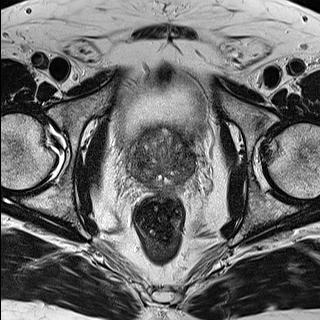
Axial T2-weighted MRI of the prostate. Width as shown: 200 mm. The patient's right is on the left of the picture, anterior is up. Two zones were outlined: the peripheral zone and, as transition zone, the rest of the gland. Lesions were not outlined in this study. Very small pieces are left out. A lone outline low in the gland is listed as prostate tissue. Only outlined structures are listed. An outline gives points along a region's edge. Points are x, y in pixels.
Findings: The transition zone is at outline 157,128 175,131 191,148 196,166 189,177 169,185 145,185 131,174 132,152 147,134.